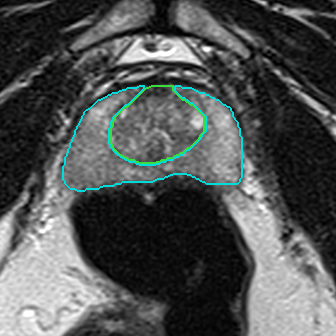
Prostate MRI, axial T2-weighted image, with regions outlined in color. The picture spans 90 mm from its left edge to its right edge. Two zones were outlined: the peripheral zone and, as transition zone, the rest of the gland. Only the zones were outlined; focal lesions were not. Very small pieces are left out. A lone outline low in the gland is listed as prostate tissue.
{"cyan": "peripheral zone (PZ)", "green": "transition zone"}